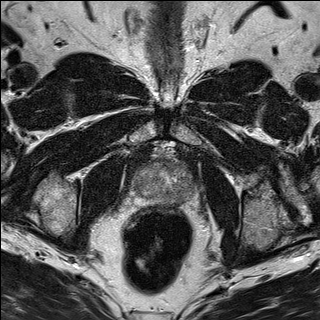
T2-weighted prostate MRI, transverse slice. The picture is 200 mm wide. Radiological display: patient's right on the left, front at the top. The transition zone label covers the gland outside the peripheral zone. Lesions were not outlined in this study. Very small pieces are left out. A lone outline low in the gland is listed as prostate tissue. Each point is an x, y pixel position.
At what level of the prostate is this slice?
Apex.
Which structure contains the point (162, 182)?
The prostate.